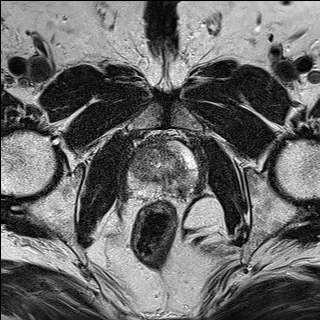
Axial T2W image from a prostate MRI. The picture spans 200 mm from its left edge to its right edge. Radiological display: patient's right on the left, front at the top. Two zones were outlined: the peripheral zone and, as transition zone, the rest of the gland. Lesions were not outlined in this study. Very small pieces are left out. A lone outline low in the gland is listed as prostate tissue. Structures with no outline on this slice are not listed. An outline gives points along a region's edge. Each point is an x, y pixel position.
Findings: Position of the peripheral zone (PZ): outline 167,139 184,143 193,152 201,170 197,191 183,196 163,194 149,198 137,197 131,192 127,183 129,167 138,178 144,180 171,179 182,169 183,161 167,149. Position of the transition zone (TZ): outline 151,139 167,139 167,148 182,158 182,170 174,178 139,179 129,167 139,146. About 45% of the gland's area here is transition zone. The peripheral zone is hyperintense to the transition zone.